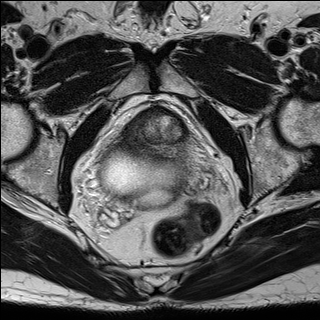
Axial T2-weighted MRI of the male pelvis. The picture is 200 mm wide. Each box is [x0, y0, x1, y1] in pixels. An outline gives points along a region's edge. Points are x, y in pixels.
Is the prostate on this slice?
Yes.
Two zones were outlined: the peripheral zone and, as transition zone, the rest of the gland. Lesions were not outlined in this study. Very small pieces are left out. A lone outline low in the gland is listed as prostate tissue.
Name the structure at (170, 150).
The peripheral zone (PZ).
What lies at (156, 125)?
The transition zone.
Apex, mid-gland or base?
Base.